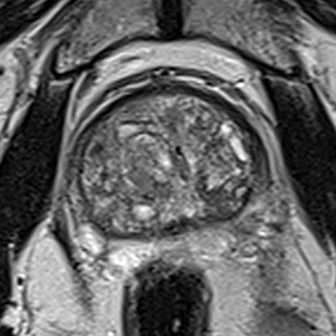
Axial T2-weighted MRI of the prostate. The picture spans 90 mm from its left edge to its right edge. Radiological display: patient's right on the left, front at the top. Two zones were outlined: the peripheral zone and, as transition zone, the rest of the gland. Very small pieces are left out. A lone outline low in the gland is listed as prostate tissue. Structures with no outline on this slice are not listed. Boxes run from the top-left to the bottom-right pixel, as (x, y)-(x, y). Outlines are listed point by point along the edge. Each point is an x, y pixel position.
- Level: mid-gland.
- Position of the peripheral zone: outline (79, 142) (80, 172) (77, 181) (82, 198) (98, 230) (111, 239) (157, 235) (230, 220) (243, 205) (250, 182) (261, 165) (262, 209) (259, 218) (243, 241) (223, 251) (172, 251) (130, 265) (95, 258) (82, 243) (80, 226) (70, 198) (70, 162).
- Transition zone (TZ): box (77, 95)-(262, 239).
- The gland measures 51 mm transverse by 46 mm anteroposterior on this slice.
- About 80% of the gland's area here is transition zone.